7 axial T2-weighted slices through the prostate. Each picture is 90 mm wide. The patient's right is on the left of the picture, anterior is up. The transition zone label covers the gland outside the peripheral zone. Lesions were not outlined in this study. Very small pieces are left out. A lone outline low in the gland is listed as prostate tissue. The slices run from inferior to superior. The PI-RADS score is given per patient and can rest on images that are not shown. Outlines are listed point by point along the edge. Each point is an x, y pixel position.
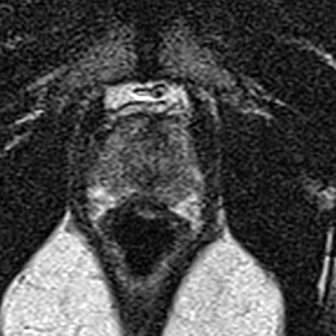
Picture 1, apex. Peripheral zone (PZ): outline 133,117 145,118 143,128 122,152 122,167 127,179 142,190 153,190 173,177 178,169 178,149 164,135 167,122 182,129 194,143 192,182 183,196 177,199 120,197 97,185 94,167 111,131 120,122.
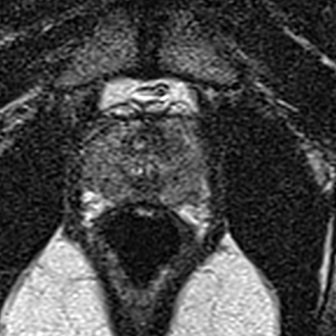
Picture 2, apex. The peripheral zone (PZ) is at outline 126,117 141,117 143,120 140,129 123,141 117,154 117,164 122,176 143,192 151,192 160,187 178,165 178,149 173,139 160,131 160,118 177,117 192,127 199,139 204,163 204,172 192,196 175,204 153,204 138,200 113,201 92,194 87,189 80,168 80,149 88,145 104,127.
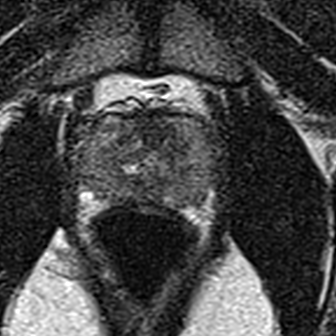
Picture 3, mid-gland. Peripheral zone (PZ): outline 158,113 185,113 197,120 206,132 211,151 211,179 203,197 197,203 181,204 163,197 102,194 90,189 82,172 82,158 97,122 105,117 124,118 127,135 111,149 108,162 133,185 153,187 180,170 185,147.
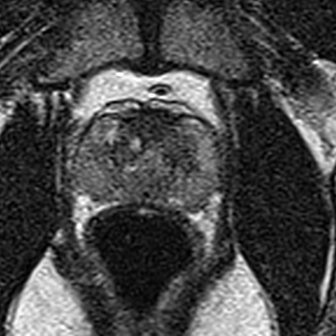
Picture 4, mid-gland. Position of the peripheral zone (PZ): outline 106,115 123,115 101,152 101,169 110,180 140,190 167,187 181,180 192,165 192,147 176,133 178,118 198,117 220,146 220,187 198,206 150,194 131,194 126,199 100,199 90,194 78,173 80,146 92,125.
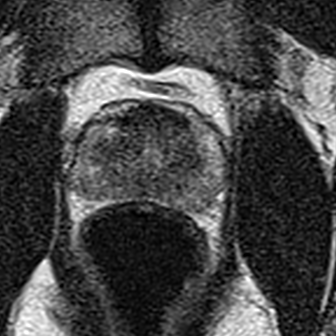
Picture 5, mid-gland. Position of the peripheral zone (PZ): outline 188,113 206,123 227,160 227,175 203,208 183,208 154,197 88,199 71,182 76,143 90,129 110,120 113,132 101,150 101,162 114,178 131,187 176,185 194,165.
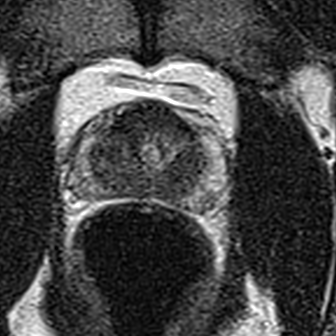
Picture 6, base. The peripheral zone (PZ) is at outline 119,106 122,110 101,131 92,149 92,165 99,176 124,192 153,195 181,192 201,170 201,149 197,140 197,130 201,129 218,144 225,160 225,179 206,208 186,211 156,196 151,199 86,199 73,189 73,153 85,125.
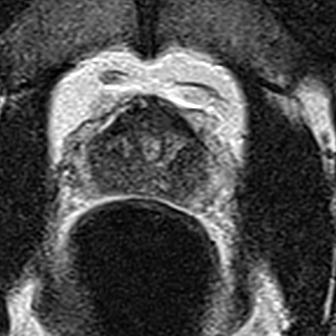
Picture 7, base. Peripheral zone (PZ): right part outline 92,137 94,141 89,152 89,162 94,181 108,194 105,197 85,194 75,179 76,155 80,146; left part outline 207,151 218,163 218,191 208,208 190,211 181,204 191,201 208,179.
At its widest the gland measures about 41 mm transverse by 29 mm anteroposterior. About 55% of the outlined gland is transition zone. PI-RADS category: 2, clinically significant cancer unlikely.